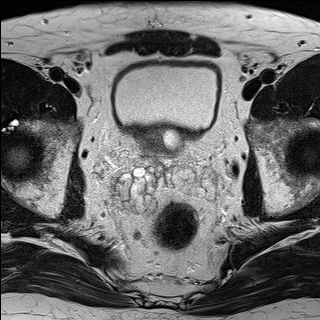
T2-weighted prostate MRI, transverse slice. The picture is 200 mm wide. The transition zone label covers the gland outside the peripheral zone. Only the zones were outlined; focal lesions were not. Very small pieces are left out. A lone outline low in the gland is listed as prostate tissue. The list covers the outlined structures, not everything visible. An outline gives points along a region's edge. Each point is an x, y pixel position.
Findings: This slice is at the base. The transition zone (TZ) is at outline 156,126 174,128 181,134 182,144 179,150 167,153 156,151 147,145 145,133.